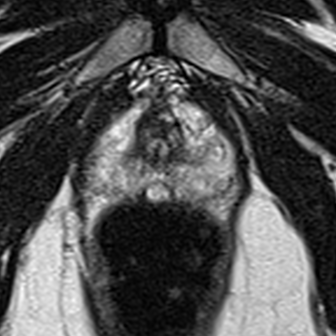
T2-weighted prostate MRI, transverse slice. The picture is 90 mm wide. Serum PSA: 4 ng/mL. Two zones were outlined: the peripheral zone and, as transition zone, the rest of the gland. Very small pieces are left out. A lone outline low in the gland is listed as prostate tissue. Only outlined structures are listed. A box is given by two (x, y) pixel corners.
Findings: This slice is at the apex. Peripheral zone (PZ): box (86, 101)-(238, 201). Position of the transition zone (TZ): box (136, 101)-(184, 173). On this slice the prostate is 41 mm wide and 27 mm front to back. The peripheral zone has higher T2 signal than the transition zone.